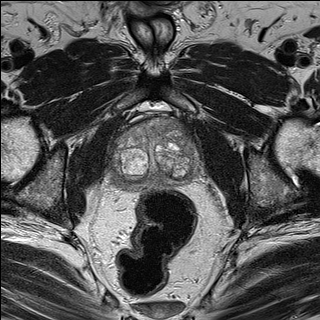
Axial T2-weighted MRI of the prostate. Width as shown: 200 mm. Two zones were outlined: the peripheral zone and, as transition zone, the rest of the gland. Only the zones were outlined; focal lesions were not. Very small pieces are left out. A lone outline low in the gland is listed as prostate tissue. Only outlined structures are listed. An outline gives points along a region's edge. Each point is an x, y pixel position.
Findings: Peripheral zone (PZ): outline (198, 159) (199, 168) (195, 176) (188, 182) (181, 185) (164, 185) (155, 188) (147, 188) (141, 191) (128, 191) (117, 186) (112, 176) (113, 172) (113, 170) (113, 171) (120, 180) (129, 185) (134, 182) (143, 181) (151, 177) (162, 177) (180, 182) (187, 178) (193, 172) (196, 166). Transition zone (TZ): outline (157, 118) (175, 120) (190, 133) (197, 151) (193, 173) (181, 182) (161, 177) (130, 185) (122, 182) (111, 166) (114, 141) (126, 128). The gland measures 56 mm transverse by 46 mm anteroposterior on this slice.